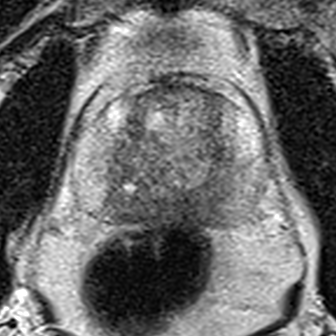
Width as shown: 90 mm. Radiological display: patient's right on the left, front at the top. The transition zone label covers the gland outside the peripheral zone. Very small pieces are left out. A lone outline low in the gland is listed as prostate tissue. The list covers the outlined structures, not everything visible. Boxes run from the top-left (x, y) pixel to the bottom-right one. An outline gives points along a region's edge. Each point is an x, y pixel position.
{"study": "Axial T2W image from a prostate MRI", "level": "mid-gland", "peripheral zone": "outline 140,85 152,86 132,105 122,125 120,154 127,180 152,200 179,202 200,195 220,159 220,97 248,116 267,150 272,185 250,218 232,225 114,221 83,207 73,182 78,149 104,111", "transition zone (TZ)": "box (120, 85) to (220, 202)", "gland size": "53 x 38 mm (transverse x anteroposterior)"}